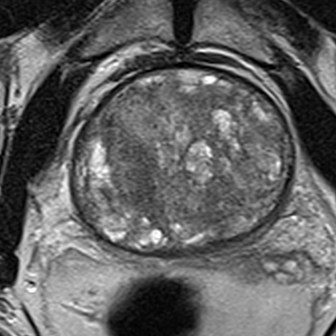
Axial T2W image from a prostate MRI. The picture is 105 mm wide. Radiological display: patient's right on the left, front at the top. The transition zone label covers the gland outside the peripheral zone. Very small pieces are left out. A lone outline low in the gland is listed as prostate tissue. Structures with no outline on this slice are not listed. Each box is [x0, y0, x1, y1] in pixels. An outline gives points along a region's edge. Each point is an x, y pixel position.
Level: mid-gland. Peripheral zone (PZ): outline 280,205 272,224 256,238 216,258 169,260 161,256 145,256 128,247 128,244 136,244 166,252 215,246 255,228. The transition zone is at box [73, 64, 291, 252]. On this slice the prostate is 68 mm wide and 61 mm front to back.